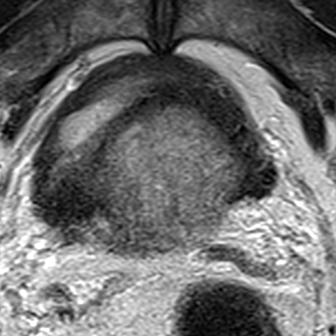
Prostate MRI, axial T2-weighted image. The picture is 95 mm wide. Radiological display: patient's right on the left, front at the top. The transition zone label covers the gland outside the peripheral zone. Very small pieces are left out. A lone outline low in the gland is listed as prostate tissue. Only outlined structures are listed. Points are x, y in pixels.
Level: base. Transition zone (TZ): (171, 171).